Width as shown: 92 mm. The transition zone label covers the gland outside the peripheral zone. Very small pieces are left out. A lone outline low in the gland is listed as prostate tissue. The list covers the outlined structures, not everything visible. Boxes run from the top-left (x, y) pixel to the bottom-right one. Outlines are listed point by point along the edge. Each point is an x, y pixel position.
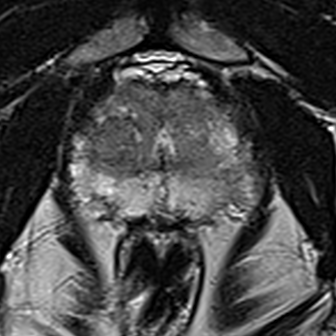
{"study": "T2-weighted prostate MRI, transverse slice", "peripheral zone": "outline 237,134 244,148 239,188 202,220 123,220 82,191 83,151 101,171 122,177 145,167 186,172 214,157", "transition zone (TZ)": "box (85, 82) to (238, 178)", "peripheral zone signal": "hyperintense to the transition zone"}